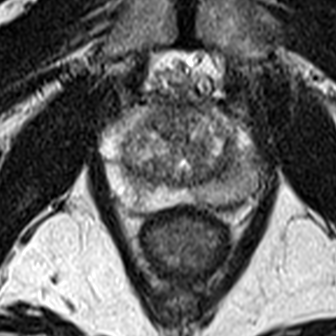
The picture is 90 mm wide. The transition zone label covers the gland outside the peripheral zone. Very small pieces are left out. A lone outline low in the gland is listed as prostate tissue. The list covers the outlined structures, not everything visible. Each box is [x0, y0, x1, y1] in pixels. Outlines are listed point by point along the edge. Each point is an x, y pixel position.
Axial T2W image from a prostate MRI. This slice is at the apex. Peripheral zone (PZ): outline 149,104 157,105 140,123 123,155 131,171 162,185 192,185 213,178 233,153 236,123 249,132 256,146 260,169 253,188 230,202 180,202 155,211 121,206 107,185 102,140 122,115. Position of the transition zone (TZ): box [123, 104, 235, 185]. The transition zone makes up about 50% of the gland's cross-section. The peripheral zone is hyperintense to the transition zone.